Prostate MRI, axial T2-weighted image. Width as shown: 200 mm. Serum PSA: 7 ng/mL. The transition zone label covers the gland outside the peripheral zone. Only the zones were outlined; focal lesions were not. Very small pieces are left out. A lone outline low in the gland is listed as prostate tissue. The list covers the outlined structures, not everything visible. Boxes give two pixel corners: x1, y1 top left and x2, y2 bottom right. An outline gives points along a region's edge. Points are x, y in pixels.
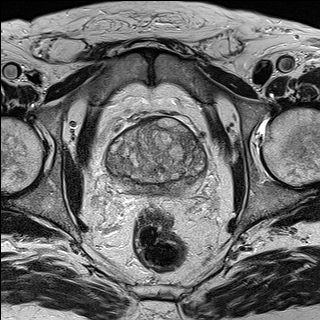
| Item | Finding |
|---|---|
| Level | mid-gland |
| Peripheral zone (PZ) | outline 206,167 198,184 176,193 131,192 120,187 110,173 117,177 129,179 141,184 159,184 184,180 199,173 |
| Transition zone (TZ) | box x1=106 y1=118 x2=206 y2=184 |
| Gland size | 63 x 47 mm (transverse x anteroposterior) |
| Transition zone share | about 85% of the gland's area |